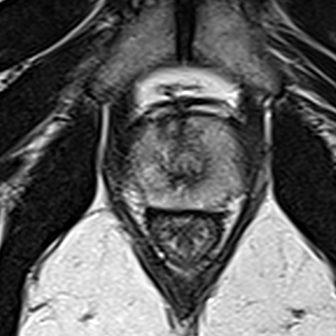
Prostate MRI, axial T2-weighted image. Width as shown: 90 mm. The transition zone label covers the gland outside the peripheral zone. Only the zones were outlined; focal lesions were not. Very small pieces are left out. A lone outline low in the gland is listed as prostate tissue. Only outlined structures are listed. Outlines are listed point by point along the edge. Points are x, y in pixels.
Peripheral zone: outline (209, 121) (230, 126) (240, 138) (247, 159) (240, 186) (226, 198) (200, 205) (176, 203) (149, 193) (130, 168) (128, 148) (133, 136) (143, 126) (153, 126) (163, 164) (176, 177) (194, 184) (204, 177) (214, 155) (205, 134). The transition zone is at outline (169, 114) (202, 117) (207, 122) (205, 133) (214, 156) (204, 178) (195, 184) (175, 177) (161, 161) (156, 130) (150, 124). The gland measures 32 mm transverse by 24 mm anteroposterior on this slice. The peripheral zone is hyperintense to the transition zone.